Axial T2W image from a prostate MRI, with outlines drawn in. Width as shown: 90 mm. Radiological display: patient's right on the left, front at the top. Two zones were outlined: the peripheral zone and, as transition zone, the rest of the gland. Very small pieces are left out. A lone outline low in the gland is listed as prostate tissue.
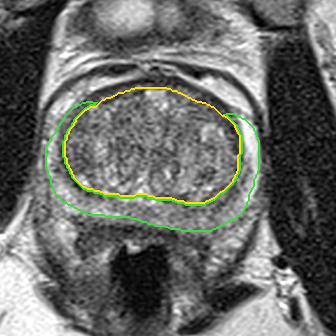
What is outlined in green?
The peripheral zone (PZ).
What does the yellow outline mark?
The transition zone (TZ).
This slice is at the mid-gland. On this slice the prostate is 58 mm wide and 39 mm front to back.